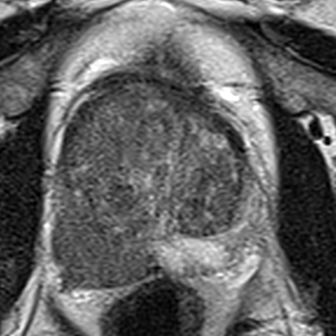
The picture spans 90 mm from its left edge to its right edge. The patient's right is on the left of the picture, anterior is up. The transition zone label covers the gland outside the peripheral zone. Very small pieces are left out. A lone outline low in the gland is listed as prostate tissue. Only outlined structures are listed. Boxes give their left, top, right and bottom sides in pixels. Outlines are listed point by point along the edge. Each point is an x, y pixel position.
{"study": "Axial T2W image from a prostate MRI", "level": "mid-gland", "peripheral zone": "outline (247, 165) (258, 189) (258, 214) (246, 240) (220, 262) (201, 271) (122, 283) (84, 283) (60, 267) (55, 255) (55, 216) (68, 172) (71, 188) (83, 207) (110, 229) (131, 236) (175, 239) (217, 229) (234, 214) (244, 190)", "transition zone": "box left=66, top=75, right=246, bottom=239", "transition zone share": "about 70% of the gland's area"}